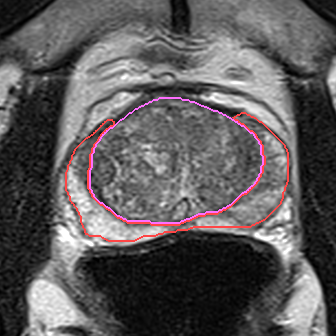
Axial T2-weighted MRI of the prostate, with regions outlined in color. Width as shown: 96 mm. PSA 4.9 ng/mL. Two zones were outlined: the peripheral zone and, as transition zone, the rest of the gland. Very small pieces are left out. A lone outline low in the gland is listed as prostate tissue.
Red: the peripheral zone. The magenta line outlines the transition zone.
Level: mid-gland.